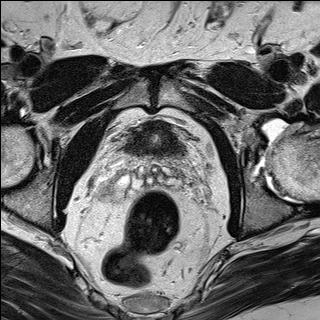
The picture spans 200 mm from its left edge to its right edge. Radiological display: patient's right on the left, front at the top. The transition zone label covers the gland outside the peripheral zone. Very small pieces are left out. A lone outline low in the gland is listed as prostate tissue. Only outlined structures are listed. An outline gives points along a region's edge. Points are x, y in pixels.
- Axial T2-weighted MRI of the prostate.
- The slice passes through the prostate at the base.
- Transition zone (TZ): outline 151,128 162,129 170,136 170,145 162,153 151,152 142,144 143,133.